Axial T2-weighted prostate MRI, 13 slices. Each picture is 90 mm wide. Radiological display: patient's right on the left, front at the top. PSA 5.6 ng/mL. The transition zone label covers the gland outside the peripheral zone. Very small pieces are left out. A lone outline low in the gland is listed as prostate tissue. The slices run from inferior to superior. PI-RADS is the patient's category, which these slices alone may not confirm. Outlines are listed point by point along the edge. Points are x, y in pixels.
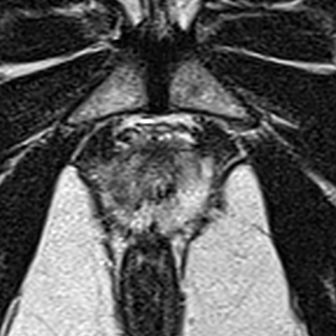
Picture 1, apex. Position of the transition zone (TZ): outline (138, 146) (192, 151) (192, 179) (167, 204) (124, 208) (104, 193) (106, 158).
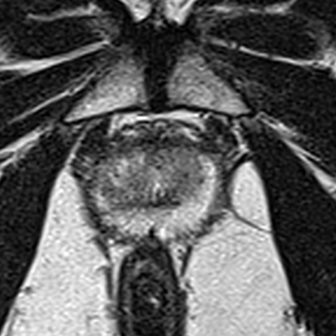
Picture 2, apex. Position of the transition zone (TZ): outline (136, 142) (197, 147) (200, 189) (163, 209) (112, 205) (92, 170).
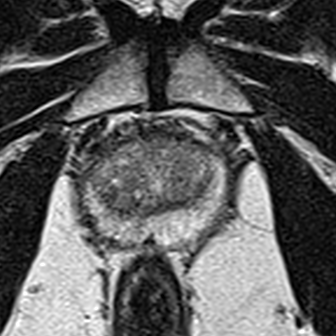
Picture 3, apex. Position of the transition zone (TZ): outline (147, 136) (210, 150) (208, 186) (188, 206) (153, 218) (107, 211) (87, 173) (106, 151).
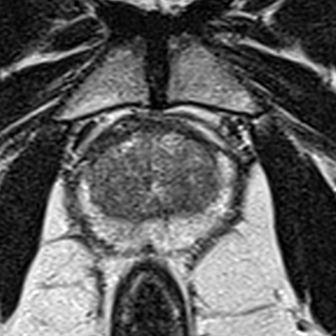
Picture 4, apex. Transition zone (TZ): outline (138, 131) (172, 131) (214, 148) (219, 197) (195, 216) (105, 216) (90, 200) (84, 169).
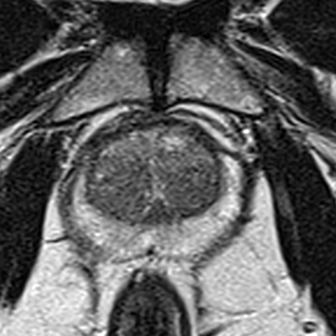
Picture 5, mid-gland. Transition zone (TZ): outline (160, 124) (216, 146) (219, 200) (178, 226) (105, 221) (89, 205) (84, 162) (117, 134).
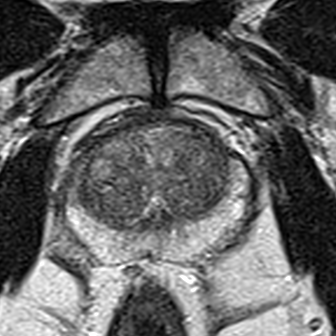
Picture 6, mid-gland. Position of the transition zone (TZ): outline (147, 121) (188, 124) (227, 148) (222, 193) (195, 220) (108, 228) (76, 201) (70, 180) (100, 141).
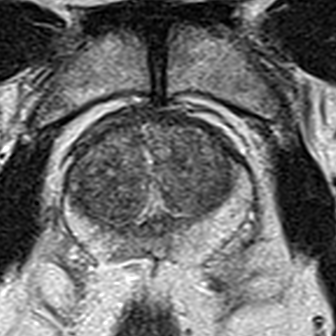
Picture 7, mid-gland. Transition zone (TZ): outline (145, 119) (207, 131) (239, 157) (240, 171) (227, 196) (188, 228) (121, 237) (93, 225) (65, 188) (97, 139).
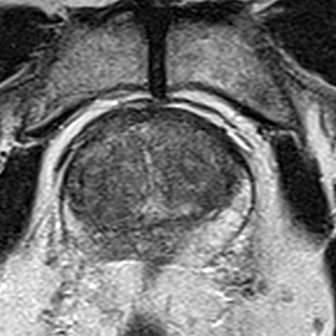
Picture 8, mid-gland. The transition zone (TZ) is at outline (143, 117) (208, 129) (244, 166) (235, 199) (188, 233) (133, 237) (97, 228) (63, 197) (90, 141).
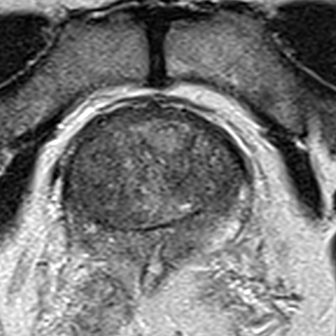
Picture 9, mid-gland. Position of the transition zone (TZ): outline (150, 111) (207, 125) (234, 152) (239, 178) (207, 213) (151, 229) (110, 227) (83, 208) (71, 162) (103, 125).
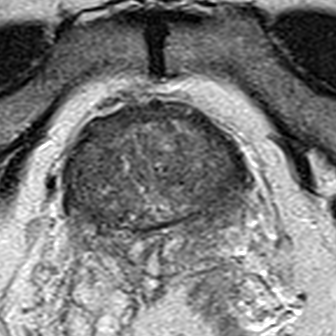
Picture 10, base. Transition zone (TZ): outline (154, 107) (203, 119) (233, 150) (230, 201) (171, 233) (85, 223) (65, 189) (75, 149) (103, 121).
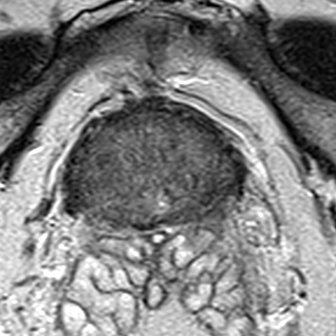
Picture 11, base. Position of the transition zone (TZ): outline (136, 113) (196, 123) (229, 152) (234, 176) (220, 206) (172, 227) (101, 225) (76, 207) (78, 150) (98, 127).
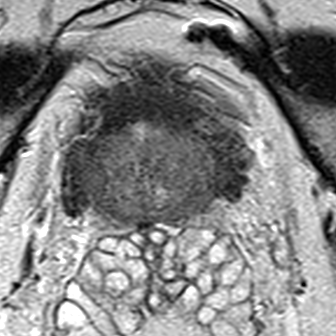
Picture 12, base. Position of the transition zone (TZ): outline (129, 125) (165, 125) (203, 141) (215, 159) (208, 204) (167, 222) (112, 215) (90, 184) (90, 161).
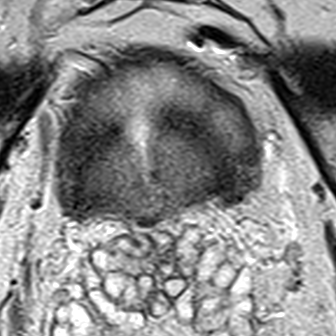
Picture 13, base. Transition zone (TZ): outline (164, 136) (191, 141) (209, 163) (192, 201) (135, 216) (99, 191) (93, 173) (106, 151).
Largest cross-section: about 50 x 38 mm (transverse x anteroposterior). About 75% of the outlined gland is transition zone. PI-RADS 2: clinically significant cancer unlikely.